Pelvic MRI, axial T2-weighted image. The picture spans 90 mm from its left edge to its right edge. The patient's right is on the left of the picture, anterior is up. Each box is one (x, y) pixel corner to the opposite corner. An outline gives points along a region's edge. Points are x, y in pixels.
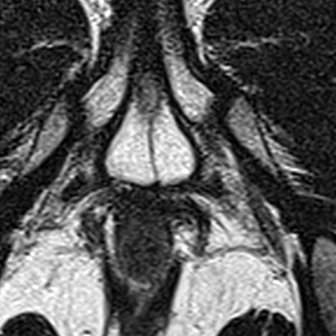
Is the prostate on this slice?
The prostate is not on this slice. The slice lies below the apex of the gland.